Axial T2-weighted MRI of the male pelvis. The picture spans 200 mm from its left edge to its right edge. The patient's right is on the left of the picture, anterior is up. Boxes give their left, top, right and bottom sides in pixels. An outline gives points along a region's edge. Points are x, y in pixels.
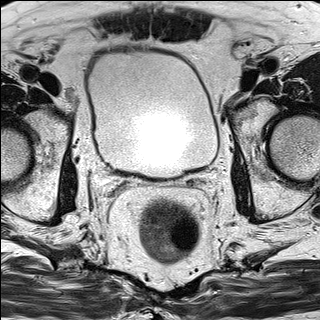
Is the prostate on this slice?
This slice does not pass through the prostate. The slice lies above the base of the gland.